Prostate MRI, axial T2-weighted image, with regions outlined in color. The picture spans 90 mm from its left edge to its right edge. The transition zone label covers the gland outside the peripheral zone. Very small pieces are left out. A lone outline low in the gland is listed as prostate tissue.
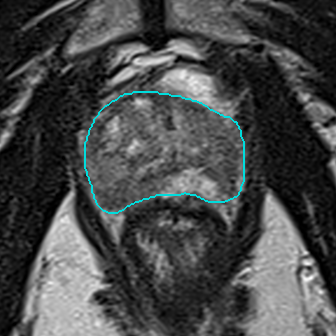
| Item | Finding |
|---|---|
| Cyan | prostate tissue |